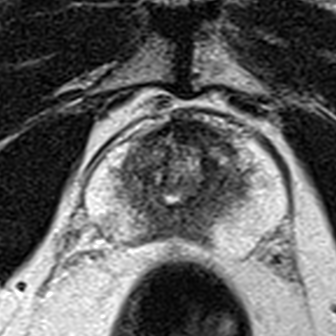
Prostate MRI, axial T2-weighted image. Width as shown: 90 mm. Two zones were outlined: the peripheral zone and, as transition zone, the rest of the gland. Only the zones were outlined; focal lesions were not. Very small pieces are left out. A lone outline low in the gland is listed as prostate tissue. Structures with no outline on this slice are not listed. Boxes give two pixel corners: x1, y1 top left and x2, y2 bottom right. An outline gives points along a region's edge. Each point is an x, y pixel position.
Level: mid-gland. Peripheral zone: outline 204,119 253,134 281,162 288,179 288,207 262,247 243,257 226,257 179,236 125,243 97,227 85,203 87,181 113,150 146,129 153,130 134,149 129,161 127,188 156,224 172,231 191,231 226,208 241,185 241,161 225,138 202,124. Transition zone: box x1=127 y1=119 x2=241 y2=231. On this slice the prostate is 54 mm wide and 37 mm front to back. The peripheral zone has higher T2 signal than the transition zone.